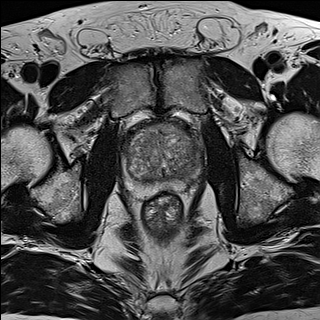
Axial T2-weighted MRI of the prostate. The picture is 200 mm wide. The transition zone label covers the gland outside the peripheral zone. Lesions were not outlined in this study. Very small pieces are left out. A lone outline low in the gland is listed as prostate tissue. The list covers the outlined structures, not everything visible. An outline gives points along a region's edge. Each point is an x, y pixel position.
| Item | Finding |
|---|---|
| Peripheral zone (PZ) | outline 193,137 199,140 203,148 203,167 196,182 188,189 180,193 161,193 149,199 137,198 128,191 122,180 122,154 128,156 128,171 133,178 139,181 166,180 185,173 191,167 194,160 194,147 191,140 |
| Transition zone | outline 154,121 181,127 194,143 195,161 180,177 138,182 127,172 127,146 140,127 |
| Gland size | 51 x 48 mm (transverse x anteroposterior) |
| Transition zone share | about 65% of the gland's area |